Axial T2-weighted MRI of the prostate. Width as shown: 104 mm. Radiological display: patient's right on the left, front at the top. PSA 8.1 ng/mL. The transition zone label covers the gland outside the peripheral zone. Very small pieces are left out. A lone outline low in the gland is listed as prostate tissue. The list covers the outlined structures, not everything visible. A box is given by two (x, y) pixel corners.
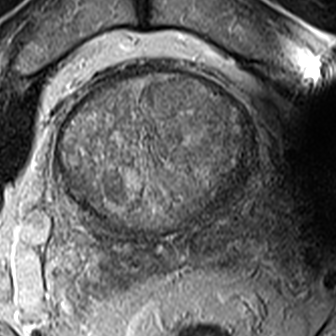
The transition zone is at box (56, 73)-(253, 238).